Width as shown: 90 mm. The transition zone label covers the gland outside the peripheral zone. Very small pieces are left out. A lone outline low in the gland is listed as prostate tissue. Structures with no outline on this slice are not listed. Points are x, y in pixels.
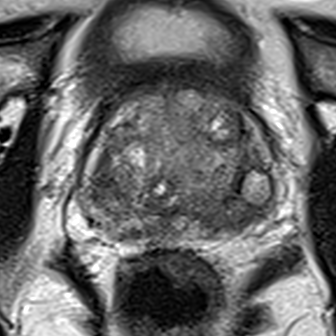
T2-weighted prostate MRI, transverse slice. Position of the transition zone: (181, 158).